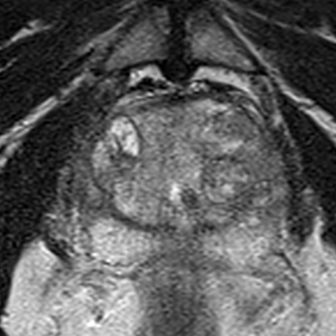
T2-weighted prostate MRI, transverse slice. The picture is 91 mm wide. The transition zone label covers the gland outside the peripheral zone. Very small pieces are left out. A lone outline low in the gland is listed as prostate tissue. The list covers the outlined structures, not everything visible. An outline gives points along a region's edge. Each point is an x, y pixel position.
Peripheral zone: outline 88,180 138,225 172,235 189,235 223,223 245,206 263,180 268,189 273,241 248,265 231,265 202,249 172,249 126,265 111,265 100,260 86,241 79,189. The transition zone is at outline 197,93 233,100 260,127 262,186 238,215 203,233 149,231 83,181 87,146 121,109. The gland measures 53 mm transverse by 46 mm anteroposterior on this slice.